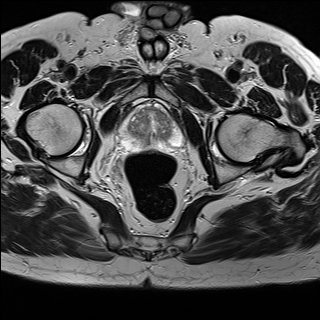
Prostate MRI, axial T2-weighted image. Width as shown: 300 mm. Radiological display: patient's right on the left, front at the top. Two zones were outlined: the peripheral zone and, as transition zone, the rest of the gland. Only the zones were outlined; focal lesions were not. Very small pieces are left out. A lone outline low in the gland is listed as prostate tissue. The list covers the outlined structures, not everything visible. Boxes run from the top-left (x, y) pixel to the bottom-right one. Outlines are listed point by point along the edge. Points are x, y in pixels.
The peripheral zone is at outline 143,103 159,105 175,118 183,136 183,143 177,151 167,152 153,145 140,152 131,152 123,146 120,141 120,126 123,120, with a gap at outline 146,105 159,110 168,117 173,126 168,138 162,139 154,136 139,141 132,135 128,121. Position of the transition zone: box (129, 106) to (172, 140). About 45% of the gland's area here is transition zone. The peripheral zone is hyperintense to the transition zone.